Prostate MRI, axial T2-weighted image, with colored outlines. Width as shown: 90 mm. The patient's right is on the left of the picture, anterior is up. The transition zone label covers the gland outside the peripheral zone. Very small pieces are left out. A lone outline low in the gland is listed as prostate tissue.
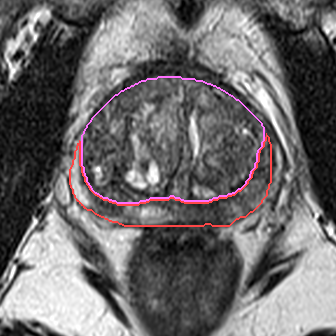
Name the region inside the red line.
The peripheral zone.
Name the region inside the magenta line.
The transition zone.
The slice passes through the prostate at the mid-gland. The gland measures 54 mm transverse by 41 mm anteroposterior on this slice. About 75% of the gland's area here is transition zone.